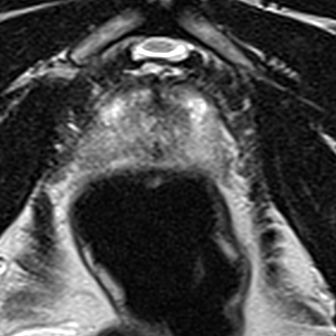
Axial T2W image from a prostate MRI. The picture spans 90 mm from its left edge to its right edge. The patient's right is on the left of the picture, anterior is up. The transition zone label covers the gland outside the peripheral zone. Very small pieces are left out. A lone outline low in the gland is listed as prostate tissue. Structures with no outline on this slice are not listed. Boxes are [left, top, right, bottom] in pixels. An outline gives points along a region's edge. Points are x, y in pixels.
- The slice passes through the prostate at the apex.
- The peripheral zone (PZ) is at outline 172,85 188,85 214,101 224,142 222,158 214,166 121,166 92,171 79,161 78,145 91,118 127,87 150,89 152,94 122,119 124,145 145,161 161,161 182,151 191,140 193,124 176,98 165,91.
- The transition zone (TZ) is at box [122, 89, 193, 161].
- The gland measures 39 mm transverse by 23 mm anteroposterior on this slice.
- About 40% of the gland's area here is transition zone.